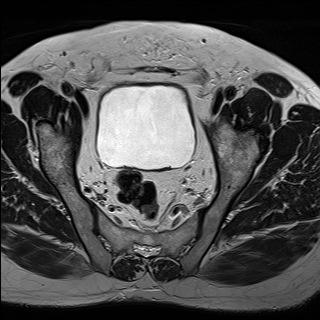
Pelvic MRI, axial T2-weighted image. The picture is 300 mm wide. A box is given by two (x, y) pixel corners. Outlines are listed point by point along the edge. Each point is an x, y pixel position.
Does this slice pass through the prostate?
No. The slice is superior to the prostate base.